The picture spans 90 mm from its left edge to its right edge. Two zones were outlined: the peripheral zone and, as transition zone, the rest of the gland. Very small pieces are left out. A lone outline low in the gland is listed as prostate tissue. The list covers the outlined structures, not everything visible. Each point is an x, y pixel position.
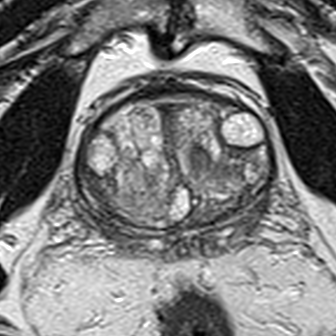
- Prostate MRI, axial T2-weighted image.
- Transition zone: (171, 161).